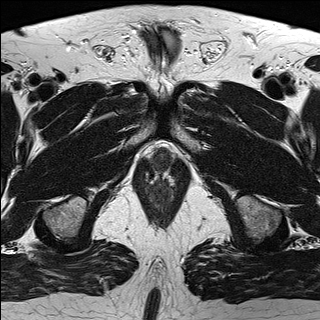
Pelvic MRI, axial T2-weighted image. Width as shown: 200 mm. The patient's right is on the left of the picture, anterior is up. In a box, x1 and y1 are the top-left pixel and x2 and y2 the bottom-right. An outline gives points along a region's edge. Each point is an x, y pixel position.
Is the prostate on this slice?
The prostate is not on this slice. The slice lies below the apex of the gland.